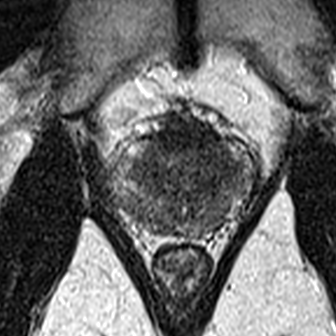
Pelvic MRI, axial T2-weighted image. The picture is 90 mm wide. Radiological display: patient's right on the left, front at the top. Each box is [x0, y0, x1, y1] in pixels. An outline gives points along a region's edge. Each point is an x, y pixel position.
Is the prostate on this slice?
Yes.
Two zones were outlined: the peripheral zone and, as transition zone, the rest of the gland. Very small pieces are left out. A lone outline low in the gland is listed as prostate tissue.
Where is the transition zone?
Outline 159,129 203,129 224,139 216,148 218,175 204,196 164,205 144,190 139,156 146,141 140,137.
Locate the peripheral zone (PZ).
Outline 138,139 147,140 140,157 142,184 165,204 189,202 210,188 217,174 215,147 221,142 240,151 247,172 245,184 235,206 214,230 191,237 133,223 121,206 117,186 124,153.
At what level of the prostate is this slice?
Mid-gland.